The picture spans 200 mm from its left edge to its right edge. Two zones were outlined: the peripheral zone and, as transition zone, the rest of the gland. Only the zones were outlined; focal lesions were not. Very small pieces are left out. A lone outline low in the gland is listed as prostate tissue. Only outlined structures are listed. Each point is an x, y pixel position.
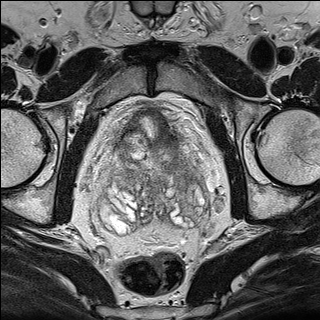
- Axial T2-weighted MRI of the prostate.
- The slice passes through the prostate at the base.
- The transition zone is at (135, 146).